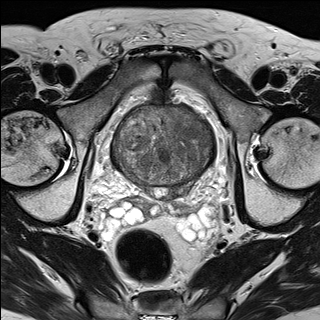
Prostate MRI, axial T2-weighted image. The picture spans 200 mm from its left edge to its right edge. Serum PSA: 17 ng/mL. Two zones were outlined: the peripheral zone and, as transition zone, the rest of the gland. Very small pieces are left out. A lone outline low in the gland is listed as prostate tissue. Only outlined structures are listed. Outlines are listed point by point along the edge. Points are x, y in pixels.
- Position of the transition zone (TZ): outline (155, 101) (190, 106) (215, 130) (217, 146) (212, 161) (184, 183) (165, 187) (138, 185) (125, 177) (113, 161) (111, 141) (125, 116) (137, 105).